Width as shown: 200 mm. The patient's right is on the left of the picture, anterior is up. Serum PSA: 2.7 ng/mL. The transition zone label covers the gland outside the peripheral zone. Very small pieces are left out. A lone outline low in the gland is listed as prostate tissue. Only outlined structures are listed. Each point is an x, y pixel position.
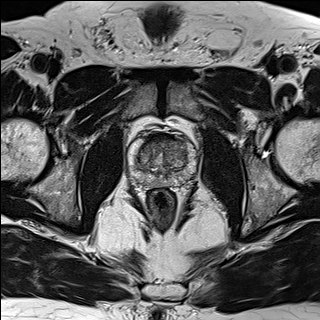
{"study": "Axial T2W image from a prostate MRI", "level": "mid-gland", "peripheral zone": "(179, 177)", "transition zone": "(162, 154)", "gland size": "46 x 33 mm (transverse x anteroposterior)", "transition zone share": "about 45% of the gland's area", "peripheral zone signal": "hyperintense to the transition zone"}